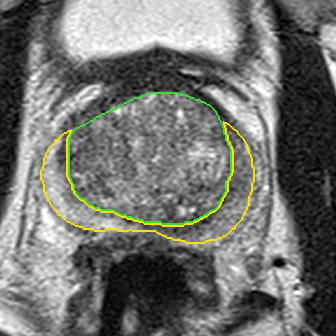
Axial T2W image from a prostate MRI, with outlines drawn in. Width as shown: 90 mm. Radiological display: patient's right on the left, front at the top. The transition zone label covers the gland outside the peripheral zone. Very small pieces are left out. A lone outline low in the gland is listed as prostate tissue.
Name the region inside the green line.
The transition zone.
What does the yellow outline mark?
The peripheral zone (PZ).
The slice passes through the prostate at the mid-gland.